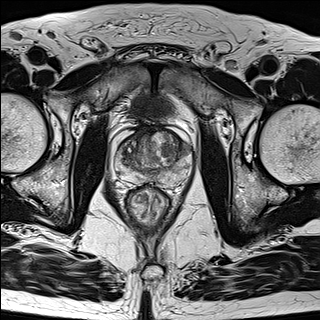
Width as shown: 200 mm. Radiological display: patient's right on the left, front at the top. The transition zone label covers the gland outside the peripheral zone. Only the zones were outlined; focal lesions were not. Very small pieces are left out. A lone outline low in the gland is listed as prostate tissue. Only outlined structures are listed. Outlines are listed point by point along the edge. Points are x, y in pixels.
Axial T2W image from a prostate MRI. Position of the peripheral zone: outline (176, 135) (188, 146) (191, 153) (190, 169) (183, 180) (174, 185) (163, 185) (153, 181) (130, 183) (119, 176) (116, 169) (116, 156) (122, 144) (125, 148) (123, 158) (130, 169) (138, 173) (154, 174) (174, 163) (179, 147) (179, 141). Transition zone: outline (145, 127) (169, 130) (180, 140) (174, 164) (155, 175) (137, 173) (123, 159) (123, 143). The gland measures 47 mm transverse by 36 mm anteroposterior on this slice. About 60% of the gland's area here is transition zone. The peripheral zone is hyperintense to the transition zone.